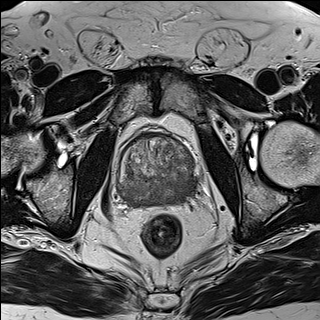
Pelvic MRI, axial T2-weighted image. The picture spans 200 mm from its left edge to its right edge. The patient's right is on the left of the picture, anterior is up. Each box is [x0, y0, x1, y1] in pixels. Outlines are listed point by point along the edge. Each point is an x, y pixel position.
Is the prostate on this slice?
Yes.
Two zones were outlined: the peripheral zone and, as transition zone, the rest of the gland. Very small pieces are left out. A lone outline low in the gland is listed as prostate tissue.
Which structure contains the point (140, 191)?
The peripheral zone (PZ).
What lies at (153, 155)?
The transition zone.
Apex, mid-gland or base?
Mid-gland.